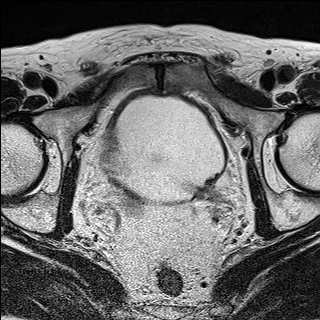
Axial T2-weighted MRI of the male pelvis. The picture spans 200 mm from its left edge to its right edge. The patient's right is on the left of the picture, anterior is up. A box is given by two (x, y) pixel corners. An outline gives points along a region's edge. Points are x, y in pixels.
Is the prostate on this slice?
No. The slice is superior to the prostate base.